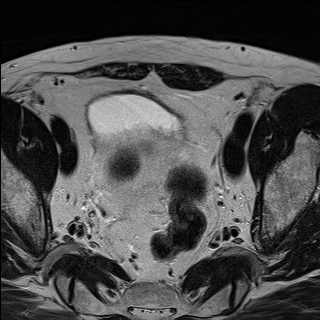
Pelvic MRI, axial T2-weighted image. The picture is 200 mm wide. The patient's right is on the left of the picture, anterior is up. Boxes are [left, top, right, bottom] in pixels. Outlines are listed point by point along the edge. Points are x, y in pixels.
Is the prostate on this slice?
No. The slice is superior to the prostate base.